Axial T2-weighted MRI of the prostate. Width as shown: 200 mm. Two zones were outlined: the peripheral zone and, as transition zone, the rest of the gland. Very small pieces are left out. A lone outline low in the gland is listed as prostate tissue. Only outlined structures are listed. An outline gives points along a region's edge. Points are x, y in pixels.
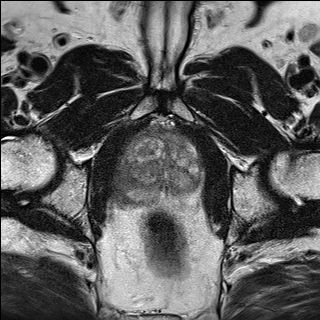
Findings: Level: apex. Position of the outlined prostate tissue: outline (151, 126) (178, 131) (191, 141) (199, 160) (198, 177) (192, 186) (143, 192) (122, 187) (119, 163) (123, 151) (135, 135).